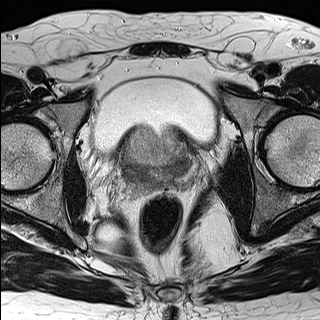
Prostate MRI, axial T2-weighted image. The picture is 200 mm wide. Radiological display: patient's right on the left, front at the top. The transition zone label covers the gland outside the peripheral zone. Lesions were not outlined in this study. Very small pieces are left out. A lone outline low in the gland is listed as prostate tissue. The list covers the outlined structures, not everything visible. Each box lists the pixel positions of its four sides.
- The slice passes through the prostate at the base.
- The peripheral zone is at box left=122, top=154, right=197, bottom=189.
- Position of the transition zone (TZ): box left=121, top=126, right=192, bottom=167.
- The gland measures 48 mm transverse by 39 mm anteroposterior on this slice.